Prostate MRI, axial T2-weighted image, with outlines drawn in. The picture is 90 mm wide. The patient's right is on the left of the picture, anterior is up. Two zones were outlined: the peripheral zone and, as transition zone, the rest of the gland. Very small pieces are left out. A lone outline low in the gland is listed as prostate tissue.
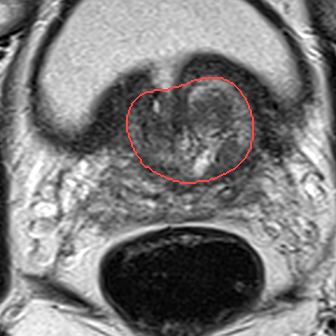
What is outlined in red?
The transition zone (TZ).
This slice is at the base.